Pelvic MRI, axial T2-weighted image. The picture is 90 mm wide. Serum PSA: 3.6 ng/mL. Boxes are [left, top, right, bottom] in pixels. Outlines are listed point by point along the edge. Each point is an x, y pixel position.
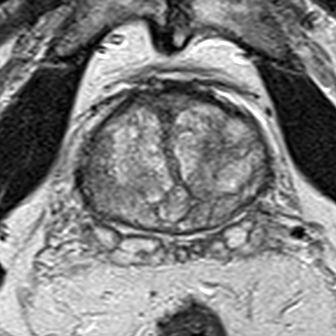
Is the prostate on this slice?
Yes.
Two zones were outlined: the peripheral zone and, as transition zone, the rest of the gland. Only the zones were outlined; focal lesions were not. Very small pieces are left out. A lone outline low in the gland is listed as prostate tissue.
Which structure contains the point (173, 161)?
The transition zone.